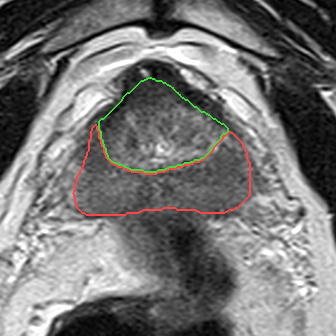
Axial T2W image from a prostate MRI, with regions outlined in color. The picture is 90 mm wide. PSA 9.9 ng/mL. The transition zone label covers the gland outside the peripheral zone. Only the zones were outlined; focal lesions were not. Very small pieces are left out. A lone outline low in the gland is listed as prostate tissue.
The red line outlines the peripheral zone. The green line outlines the transition zone.
The transition zone makes up about 45% of the gland's cross-section.